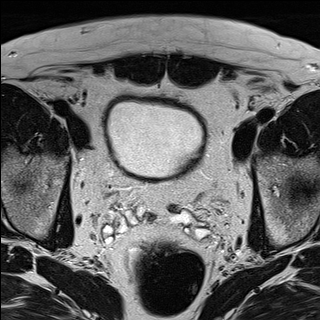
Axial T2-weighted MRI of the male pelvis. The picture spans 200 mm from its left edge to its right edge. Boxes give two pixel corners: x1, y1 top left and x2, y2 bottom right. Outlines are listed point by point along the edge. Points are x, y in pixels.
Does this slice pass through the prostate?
No. The slice is superior to the prostate base.